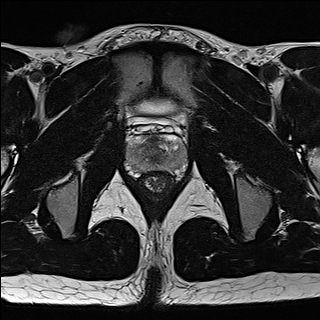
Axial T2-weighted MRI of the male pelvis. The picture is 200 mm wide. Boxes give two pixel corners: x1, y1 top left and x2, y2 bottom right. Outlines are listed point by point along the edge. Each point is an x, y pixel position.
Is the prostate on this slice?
Yes.
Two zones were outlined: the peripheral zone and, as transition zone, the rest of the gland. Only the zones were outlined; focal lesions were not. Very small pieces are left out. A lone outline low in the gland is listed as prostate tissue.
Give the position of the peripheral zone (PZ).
Outline 160,135 177,137 184,143 187,153 184,165 176,171 157,170 141,173 133,170 127,158 127,147 130,141 137,137 148,136 140,150 140,153 146,162 159,163 167,154 166,146.
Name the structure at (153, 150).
The transition zone.